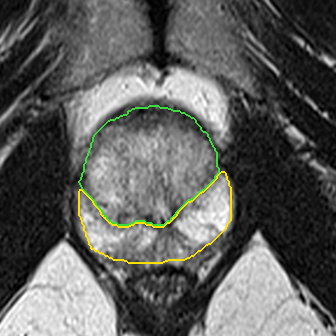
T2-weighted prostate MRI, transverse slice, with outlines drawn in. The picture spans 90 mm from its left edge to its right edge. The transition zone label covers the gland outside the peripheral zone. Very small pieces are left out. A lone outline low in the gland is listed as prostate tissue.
Yellow: the peripheral zone. Outlined in green: the transition zone.
On this slice the prostate is 41 mm wide and 43 mm front to back. The transition zone makes up about 65% of the gland's cross-section.